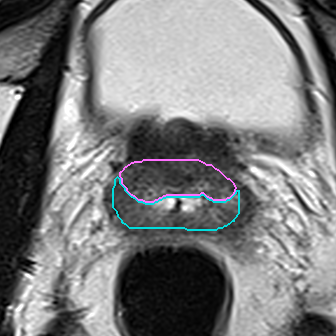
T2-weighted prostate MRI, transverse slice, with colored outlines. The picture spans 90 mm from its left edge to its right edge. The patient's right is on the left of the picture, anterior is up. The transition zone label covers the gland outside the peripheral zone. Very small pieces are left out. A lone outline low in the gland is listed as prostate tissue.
- The cyan line outlines the peripheral zone (PZ).
- The magenta line outlines the transition zone.
Level: base. The gland measures 34 mm transverse by 19 mm anteroposterior on this slice. The transition zone makes up about 50% of the gland's cross-section.